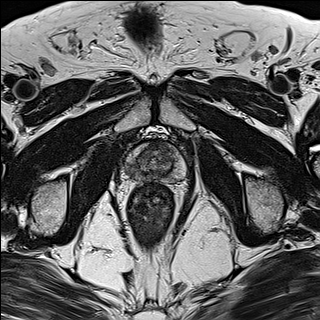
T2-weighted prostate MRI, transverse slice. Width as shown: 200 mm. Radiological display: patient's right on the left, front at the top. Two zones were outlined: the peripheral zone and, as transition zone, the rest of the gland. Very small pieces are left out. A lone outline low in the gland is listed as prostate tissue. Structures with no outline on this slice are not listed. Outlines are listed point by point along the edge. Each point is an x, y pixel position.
Position of the peripheral zone (PZ): outline 165,141 177,148 185,159 187,166 186,175 180,181 172,184 147,182 133,179 128,175 124,158 129,151 143,142 151,143 139,156 138,163 140,168 146,174 162,175 167,173 171,167 172,159. Transition zone (TZ): outline 156,141 165,142 167,145 172,158 171,168 163,175 145,174 138,164 139,155 151,142. The gland measures 39 mm transverse by 27 mm anteroposterior on this slice. The transition zone makes up about 40% of the gland's cross-section. The peripheral zone has higher T2 signal than the transition zone.